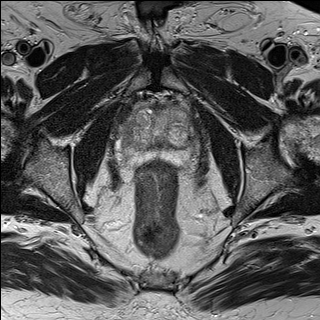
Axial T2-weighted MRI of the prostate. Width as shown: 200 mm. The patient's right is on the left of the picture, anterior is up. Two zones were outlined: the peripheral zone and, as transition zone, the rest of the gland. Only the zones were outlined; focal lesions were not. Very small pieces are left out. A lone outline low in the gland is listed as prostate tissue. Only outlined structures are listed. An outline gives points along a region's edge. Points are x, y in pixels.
Findings: The peripheral zone (PZ) is at outline (122, 139) (131, 148) (138, 151) (174, 150) (183, 147) (191, 139) (192, 151) (185, 162) (179, 166) (170, 165) (161, 159) (150, 160) (141, 165) (132, 165) (126, 161) (123, 155). Position of the transition zone (TZ): outline (154, 103) (173, 103) (186, 110) (193, 123) (193, 134) (184, 147) (137, 151) (125, 143) (122, 125) (126, 117) (137, 108). The gland measures 44 mm transverse by 39 mm anteroposterior on this slice. The peripheral zone has higher T2 signal than the transition zone.